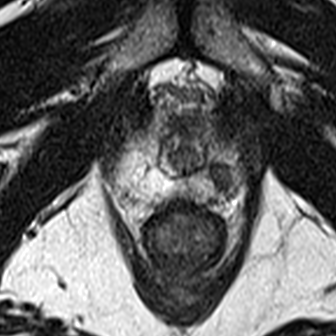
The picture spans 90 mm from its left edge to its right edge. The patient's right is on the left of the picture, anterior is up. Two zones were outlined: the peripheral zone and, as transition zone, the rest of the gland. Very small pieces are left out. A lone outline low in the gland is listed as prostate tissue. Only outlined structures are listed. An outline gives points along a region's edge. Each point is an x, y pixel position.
Axial T2-weighted MRI of the prostate. This slice is at the apex. Peripheral zone (PZ): outline 149,127 158,127 158,162 172,176 196,171 219,131 242,160 237,187 216,199 169,197 153,206 127,202 116,187 114,158 133,134. Transition zone (TZ): outline 158,122 219,128 198,174 158,172. The peripheral zone is hyperintense to the transition zone.